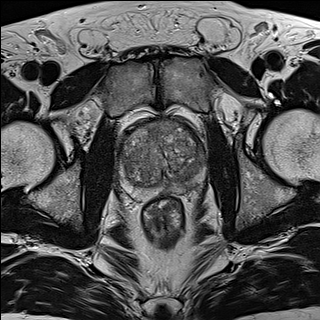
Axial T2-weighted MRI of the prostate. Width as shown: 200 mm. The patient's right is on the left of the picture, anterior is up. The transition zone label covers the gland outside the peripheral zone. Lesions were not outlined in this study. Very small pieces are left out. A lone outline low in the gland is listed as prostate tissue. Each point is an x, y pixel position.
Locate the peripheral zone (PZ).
(174, 187).
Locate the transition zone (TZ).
(161, 150).